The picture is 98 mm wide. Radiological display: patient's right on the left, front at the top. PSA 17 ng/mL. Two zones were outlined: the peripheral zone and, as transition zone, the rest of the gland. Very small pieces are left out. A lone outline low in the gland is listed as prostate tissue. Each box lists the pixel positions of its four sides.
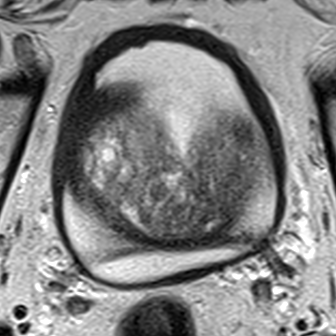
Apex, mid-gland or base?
Base.
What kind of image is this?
Axial T2-weighted MRI of the prostate.
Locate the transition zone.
Box left=83, top=103, right=256, bottom=236.